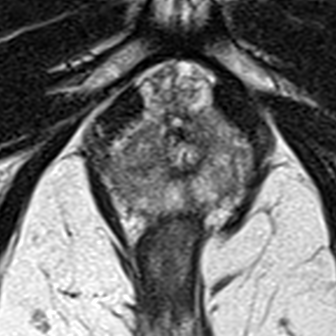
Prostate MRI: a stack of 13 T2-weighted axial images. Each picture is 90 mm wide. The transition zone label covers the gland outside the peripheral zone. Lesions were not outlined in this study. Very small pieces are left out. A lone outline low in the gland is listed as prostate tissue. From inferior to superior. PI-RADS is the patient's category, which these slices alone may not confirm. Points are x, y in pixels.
Picture 1, apex. Position of the transition zone: (179, 146).
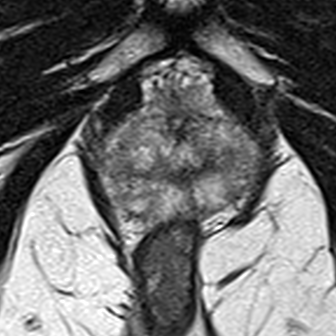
Picture 2, apex. Transition zone: (178, 139).
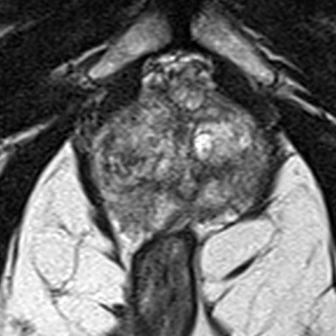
Picture 3, apex. The transition zone is at (173, 138).
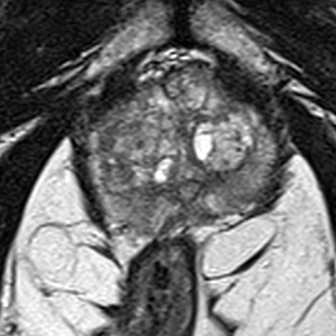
Picture 4, apex. Transition zone: (184, 132).
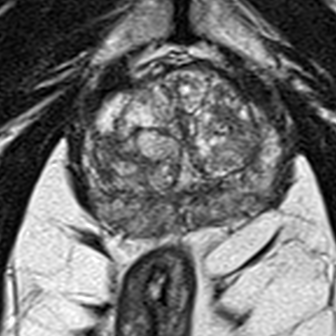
Picture 5, mid-gland. Position of the transition zone: (187, 130).
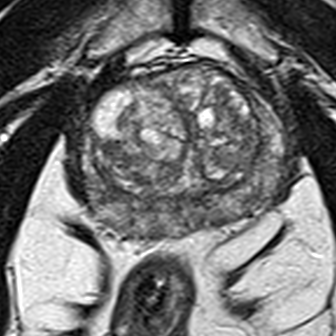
Picture 6, mid-gland. The transition zone is at (188, 130).
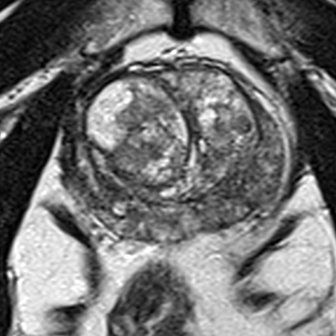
Picture 7, mid-gland. Position of the transition zone: (176, 134).
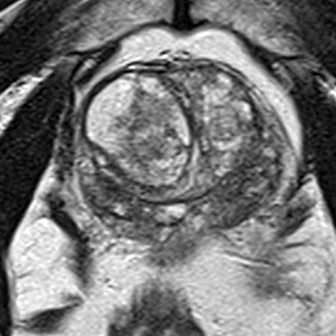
Picture 8, mid-gland. Transition zone: (168, 135).
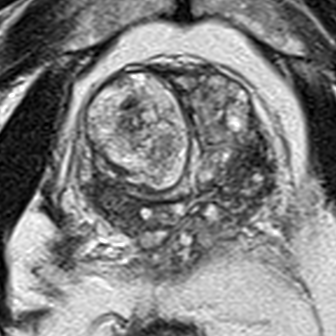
Picture 9. The transition zone is at (173, 133).
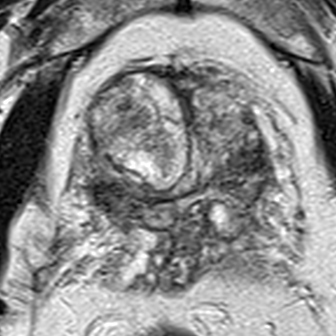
Picture 10, base. Position of the transition zone: (169, 132).
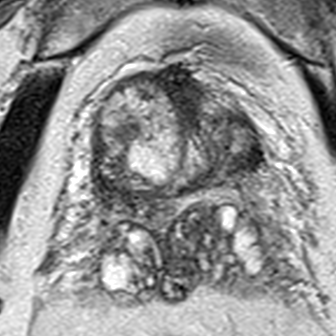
Picture 11, base. The transition zone is at (158, 133).
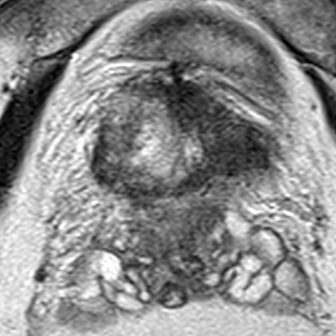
Picture 12, base. Position of the transition zone: (156, 133).
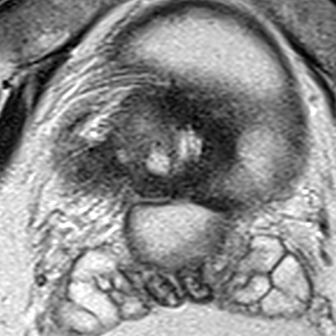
Picture 13, base. Position of the transition zone: (145, 137).
Summary: Largest cross-section: about 55 x 46 mm (transverse x anteroposterior). About 75% of the outlined gland is transition zone. PI-RADS 3: equivocal for clinically significant cancer.